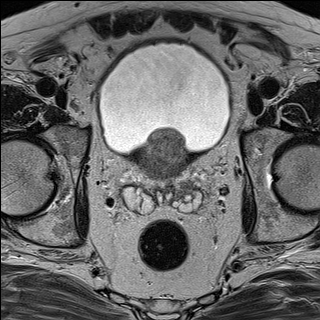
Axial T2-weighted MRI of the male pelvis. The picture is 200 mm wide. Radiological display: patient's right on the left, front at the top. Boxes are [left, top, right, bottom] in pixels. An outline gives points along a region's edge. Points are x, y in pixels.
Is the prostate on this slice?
Yes.
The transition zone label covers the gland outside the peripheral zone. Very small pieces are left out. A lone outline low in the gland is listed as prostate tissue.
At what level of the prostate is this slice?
Base.
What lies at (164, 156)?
The transition zone.